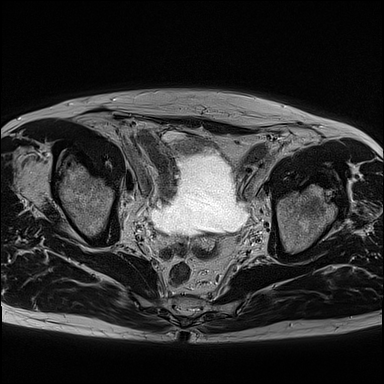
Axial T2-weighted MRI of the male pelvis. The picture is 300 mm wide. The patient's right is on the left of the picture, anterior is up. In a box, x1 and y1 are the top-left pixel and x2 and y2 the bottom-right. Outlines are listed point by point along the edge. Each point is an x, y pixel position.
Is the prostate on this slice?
The prostate is not on this slice. The slice is superior to the prostate base.